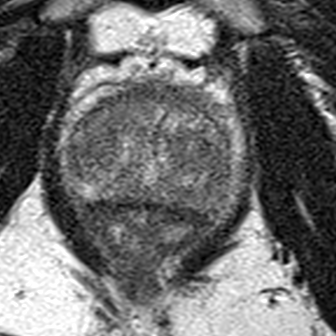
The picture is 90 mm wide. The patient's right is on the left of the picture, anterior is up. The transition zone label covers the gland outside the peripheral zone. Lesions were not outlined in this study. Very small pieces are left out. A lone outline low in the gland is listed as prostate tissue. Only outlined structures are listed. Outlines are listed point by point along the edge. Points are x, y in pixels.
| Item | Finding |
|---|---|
| Study | Axial T2W image from a prostate MRI |
| Peripheral zone | outline 111,82 195,86 230,106 244,161 237,201 222,219 200,224 169,205 97,205 63,183 60,124 72,103, leaving out outline 137,94 177,99 215,121 229,159 217,190 203,197 99,190 80,178 75,135 97,111 |
| Transition zone | outline 137,94 177,99 215,121 229,159 217,190 203,197 99,190 80,178 75,135 97,111 |
| Transition zone share | about 60% of the gland's area |